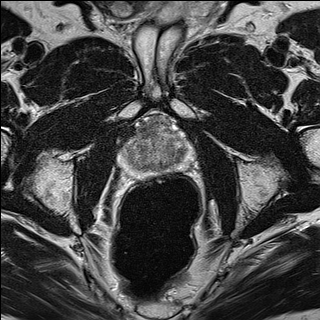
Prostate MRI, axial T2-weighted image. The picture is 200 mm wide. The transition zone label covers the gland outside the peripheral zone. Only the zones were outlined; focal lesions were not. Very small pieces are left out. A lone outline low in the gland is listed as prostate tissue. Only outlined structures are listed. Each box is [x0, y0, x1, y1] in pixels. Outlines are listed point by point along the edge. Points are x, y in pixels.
Findings: Level: apex. Peripheral zone (PZ): outline 188,144 193,152 193,160 188,167 177,171 161,173 147,179 139,179 129,174 120,163 120,152 124,146 124,150 128,159 135,166 146,170 160,170 179,162 186,154. The transition zone is at box [124, 121, 188, 170]. On this slice the prostate is 46 mm wide and 36 mm front to back. The peripheral zone is hyperintense to the transition zone.